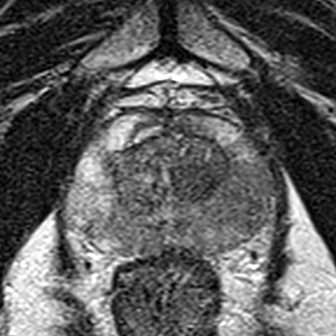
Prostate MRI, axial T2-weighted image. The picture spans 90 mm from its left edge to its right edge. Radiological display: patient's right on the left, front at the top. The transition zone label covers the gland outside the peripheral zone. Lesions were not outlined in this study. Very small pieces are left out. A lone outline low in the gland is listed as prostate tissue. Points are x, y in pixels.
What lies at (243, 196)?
The peripheral zone (PZ).
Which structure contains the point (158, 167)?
The transition zone (TZ).